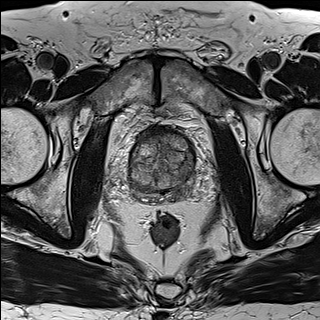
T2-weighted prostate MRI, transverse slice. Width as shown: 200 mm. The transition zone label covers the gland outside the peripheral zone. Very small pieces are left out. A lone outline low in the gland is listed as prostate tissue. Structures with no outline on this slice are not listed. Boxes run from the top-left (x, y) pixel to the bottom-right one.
Transition zone: box (129, 130) to (194, 193).